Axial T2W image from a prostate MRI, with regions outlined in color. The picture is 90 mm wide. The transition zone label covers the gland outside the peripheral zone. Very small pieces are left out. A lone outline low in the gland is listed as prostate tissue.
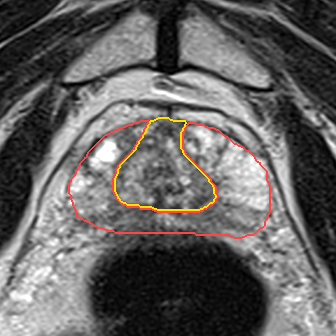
The red line outlines the peripheral zone. Outlined in yellow: the transition zone (TZ).
On this slice the prostate is 54 mm wide and 33 mm front to back. About 35% of the gland's area here is transition zone.